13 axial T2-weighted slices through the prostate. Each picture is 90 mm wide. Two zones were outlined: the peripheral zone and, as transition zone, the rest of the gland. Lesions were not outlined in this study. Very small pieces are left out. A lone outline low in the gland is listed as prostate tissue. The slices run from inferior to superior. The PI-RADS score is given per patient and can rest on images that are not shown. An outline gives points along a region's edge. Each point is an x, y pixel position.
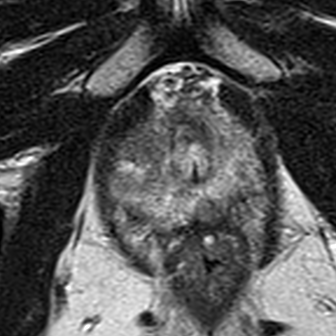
Picture 1, apex. Transition zone (TZ): outline 177,108 207,113 218,127 220,158 205,180 163,190 113,168 132,132.
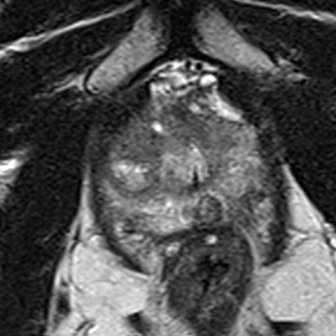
Picture 2, apex. The transition zone (TZ) is at outline 173,98 201,102 223,119 220,170 189,194 121,196 99,174 111,142 139,111.
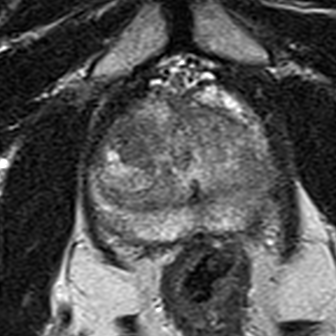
Picture 3, apex. Position of the transition zone (TZ): outline 184,92 253,131 260,150 253,183 236,197 155,211 113,204 92,157 134,106.
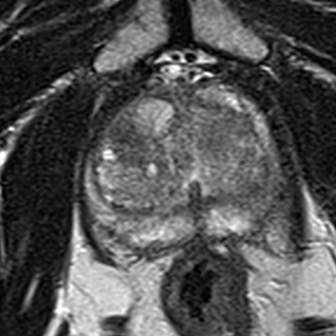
Picture 4, apex. The transition zone (TZ) is at outline 168,87 226,105 254,128 267,167 254,191 134,213 100,199 90,159 103,133 136,100.
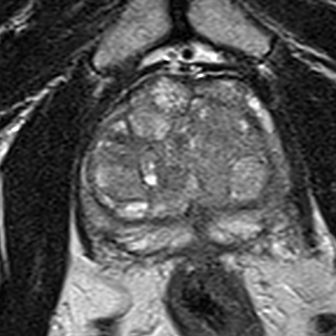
Picture 5, mid-gland. Position of the transition zone (TZ): outline 159,81 190,86 259,129 271,151 271,182 257,202 165,221 129,221 100,204 86,164 93,132 113,107.
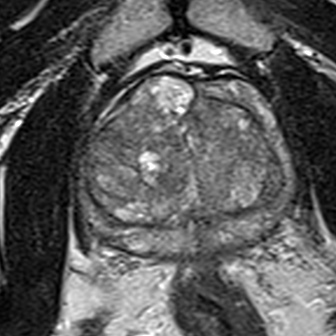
Picture 6, mid-gland. Position of the transition zone (TZ): outline 159,76 198,83 256,119 281,159 281,183 265,206 165,227 124,227 97,209 83,181 88,149 126,96.
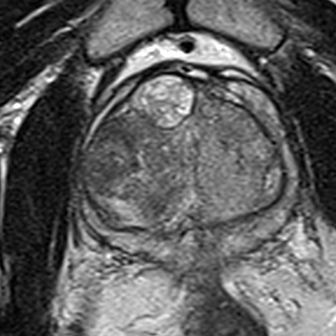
Picture 7, mid-gland. Position of the transition zone (TZ): outline 161,76 188,78 262,120 283,161 283,186 268,208 166,232 121,232 99,219 78,180 85,153 122,101.
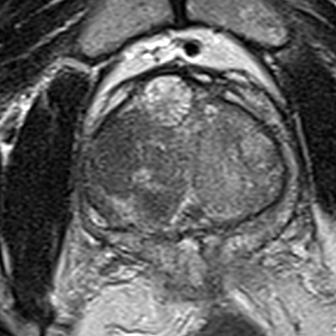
Picture 8, mid-gland. Position of the transition zone (TZ): outline 169,72 265,123 284,177 264,213 171,239 119,229 95,213 78,184 95,142 142,83.
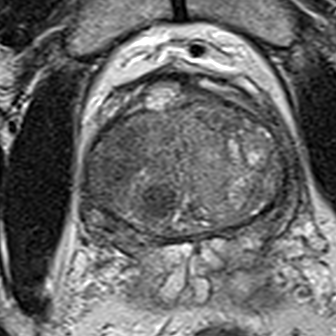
Picture 9. Position of the transition zone (TZ): outline 157,84 238,103 271,127 287,179 257,223 159,242 116,227 94,208 87,168 97,144.
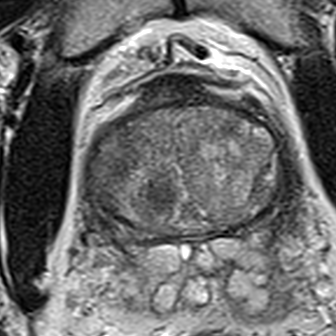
Picture 10, base. The transition zone (TZ) is at outline 182,103 239,110 272,136 282,176 254,219 155,235 98,205 91,169 103,142 146,110.
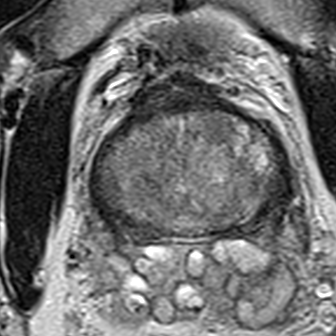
Picture 11, base. The transition zone (TZ) is at outline 185,111 230,113 264,135 274,157 264,203 244,220 205,229 154,229 117,215 99,192 106,150 143,120.
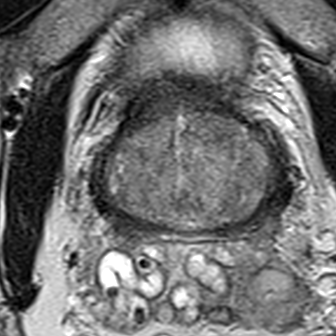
Picture 12, base. Transition zone (TZ): outline 194,114 232,119 257,136 268,157 257,206 195,228 118,208 105,187 113,150 147,124.
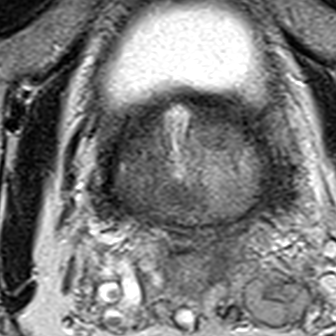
Picture 13, base. Transition zone (TZ): outline 196,125 223,127 255,154 260,179 250,204 220,218 176,220 126,199 118,186 125,152 150,134.
Summary: At its widest the gland measures about 59 mm transverse by 52 mm anteroposterior. About 75% of the outlined gland is transition zone. The peripheral zone accounts for about 25% of the outlined gland volume. Assessment category: PI-RADS 3 (equivocal for clinically significant cancer).